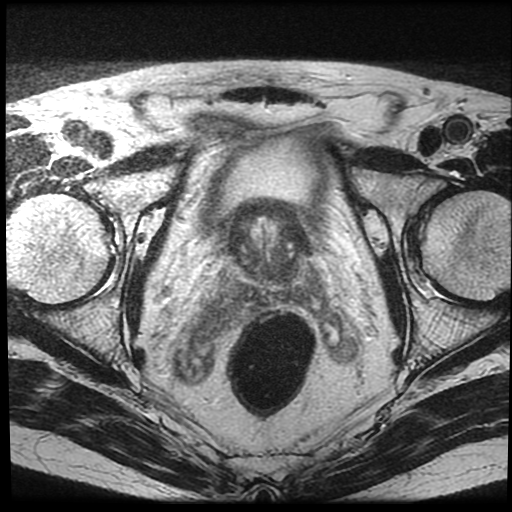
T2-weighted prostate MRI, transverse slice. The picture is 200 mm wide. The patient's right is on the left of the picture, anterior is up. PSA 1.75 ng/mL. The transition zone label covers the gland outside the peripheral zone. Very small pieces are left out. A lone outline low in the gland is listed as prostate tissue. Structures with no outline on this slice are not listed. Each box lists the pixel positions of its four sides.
Level: base. Position of the transition zone: box left=241, top=217, right=294, bottom=275.